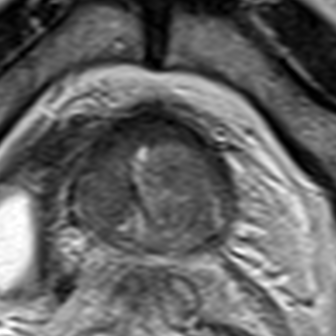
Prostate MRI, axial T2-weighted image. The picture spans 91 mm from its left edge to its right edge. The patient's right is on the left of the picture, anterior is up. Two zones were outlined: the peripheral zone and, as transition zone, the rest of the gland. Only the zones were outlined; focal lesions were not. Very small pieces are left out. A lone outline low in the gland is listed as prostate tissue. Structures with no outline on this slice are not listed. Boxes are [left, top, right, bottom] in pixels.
{"level": "base", "transition zone": "box [76, 138, 228, 255]"}